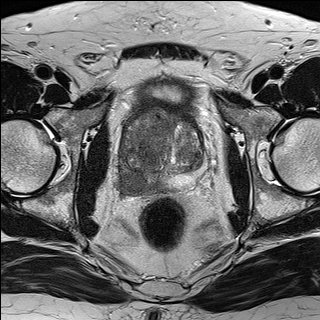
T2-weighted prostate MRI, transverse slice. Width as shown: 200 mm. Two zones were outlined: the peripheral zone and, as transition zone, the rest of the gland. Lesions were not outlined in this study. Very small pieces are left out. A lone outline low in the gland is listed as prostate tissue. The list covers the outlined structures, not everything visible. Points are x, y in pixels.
Findings: The slice passes through the prostate at the mid-gland. Peripheral zone: (132, 182). Transition zone: (156, 141). On this slice the prostate is 55 mm wide and 56 mm front to back.